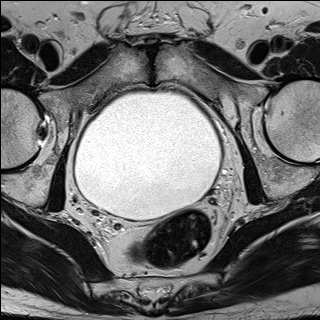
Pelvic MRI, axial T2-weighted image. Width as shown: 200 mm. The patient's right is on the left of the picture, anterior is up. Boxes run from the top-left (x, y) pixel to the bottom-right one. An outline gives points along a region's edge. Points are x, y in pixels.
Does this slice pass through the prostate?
The prostate is not on this slice. The slice lies above the base of the gland.